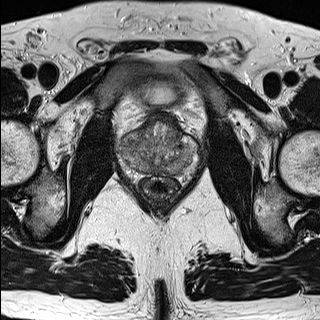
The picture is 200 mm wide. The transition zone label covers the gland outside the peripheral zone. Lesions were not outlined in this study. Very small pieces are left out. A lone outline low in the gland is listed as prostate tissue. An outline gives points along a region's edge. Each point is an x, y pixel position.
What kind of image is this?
Axial T2W image from a prostate MRI.
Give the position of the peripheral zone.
Outline 142,129 137,141 137,148 146,160 154,164 163,164 172,160 181,148 183,134 193,141 195,152 190,164 183,169 181,176 172,177 142,173 131,169 124,163 119,154 121,140.
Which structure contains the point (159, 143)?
The transition zone (TZ).
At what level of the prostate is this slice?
Mid-gland.